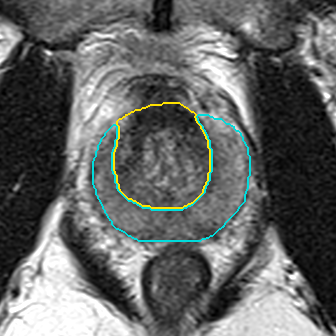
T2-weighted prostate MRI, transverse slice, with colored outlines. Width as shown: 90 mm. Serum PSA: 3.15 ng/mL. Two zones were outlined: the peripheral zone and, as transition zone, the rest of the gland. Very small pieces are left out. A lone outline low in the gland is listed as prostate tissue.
Outlines: Cyan: the peripheral zone (PZ). Yellow: the transition zone (TZ).
The gland measures 43 mm transverse by 38 mm anteroposterior on this slice.